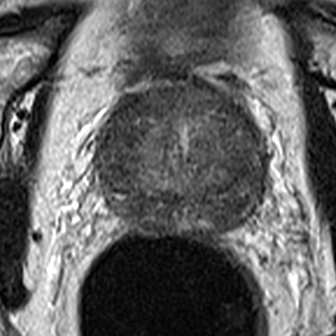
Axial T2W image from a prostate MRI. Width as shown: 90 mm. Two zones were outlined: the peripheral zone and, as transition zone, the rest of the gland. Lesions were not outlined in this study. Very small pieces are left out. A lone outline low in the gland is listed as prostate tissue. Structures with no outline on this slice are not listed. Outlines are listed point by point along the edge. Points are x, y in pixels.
Findings: Position of the peripheral zone: outline (103, 139) (117, 170) (129, 182) (169, 201) (201, 201) (222, 192) (245, 169) (258, 146) (263, 166) (261, 194) (254, 210) (226, 229) (173, 234) (141, 227) (119, 215) (103, 192) (98, 175). The transition zone is at outline (176, 87) (207, 90) (260, 143) (239, 180) (202, 203) (139, 191) (116, 172) (105, 141) (125, 107). On this slice the prostate is 44 mm wide and 39 mm front to back.